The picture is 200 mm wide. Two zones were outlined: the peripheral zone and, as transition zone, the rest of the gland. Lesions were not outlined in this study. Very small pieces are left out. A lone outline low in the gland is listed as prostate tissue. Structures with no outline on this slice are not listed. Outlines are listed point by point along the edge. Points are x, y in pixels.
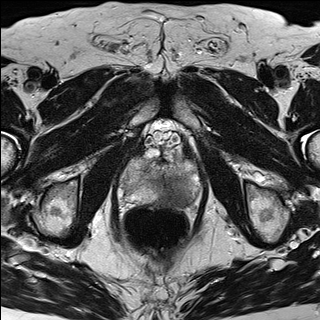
Findings: Axial T2W image from a prostate MRI. Position of the peripheral zone (PZ): outline 151,149 159,152 145,174 145,181 152,187 164,188 175,184 181,177 179,169 166,160 165,152 177,150 183,153 194,166 197,195 193,203 185,209 164,211 152,208 133,202 125,194 127,177 133,163. Transition zone (TZ): outline 156,159 166,159 179,168 181,178 176,184 154,188 145,182 146,170. On this slice the prostate is 45 mm wide and 39 mm front to back. The transition zone makes up about 25% of the gland's cross-section.